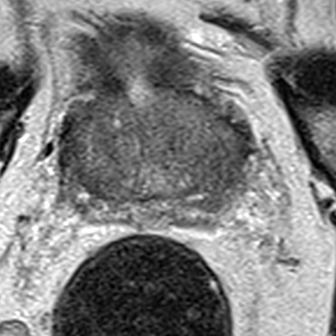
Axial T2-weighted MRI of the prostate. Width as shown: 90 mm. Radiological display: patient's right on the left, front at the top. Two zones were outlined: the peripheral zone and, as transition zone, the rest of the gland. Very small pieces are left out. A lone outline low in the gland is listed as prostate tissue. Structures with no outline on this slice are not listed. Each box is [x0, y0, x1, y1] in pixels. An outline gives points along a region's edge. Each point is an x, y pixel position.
This slice is at the base. Position of the peripheral zone (PZ): outline 69,174 79,185 94,195 114,202 138,202 143,199 175,202 186,197 210,195 233,185 234,189 217,211 203,218 120,220 87,208 76,197 68,180. Position of the transition zone (TZ): box [66, 87, 243, 202]. On this slice the prostate is 48 mm wide and 36 mm front to back. About 85% of the gland's area here is transition zone.